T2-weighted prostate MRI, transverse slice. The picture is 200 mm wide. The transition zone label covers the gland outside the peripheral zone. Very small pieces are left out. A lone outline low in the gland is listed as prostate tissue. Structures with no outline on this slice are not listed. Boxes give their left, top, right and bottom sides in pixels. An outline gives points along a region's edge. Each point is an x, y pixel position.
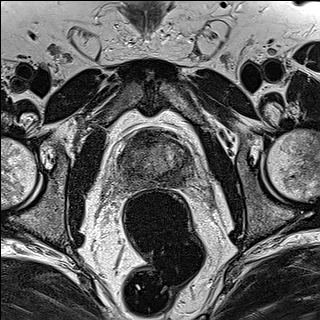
Position of the peripheral zone (PZ): outline (183, 148) (189, 152) (195, 170) (193, 178) (186, 186) (176, 189) (143, 187) (137, 190) (128, 190) (119, 183) (117, 173) (119, 160) (139, 174) (158, 177) (172, 171) (178, 165). Position of the transition zone: box left=120, top=134, right=183, bottom=177. On this slice the prostate is 49 mm wide and 35 mm front to back. About 60% of the gland's area here is transition zone.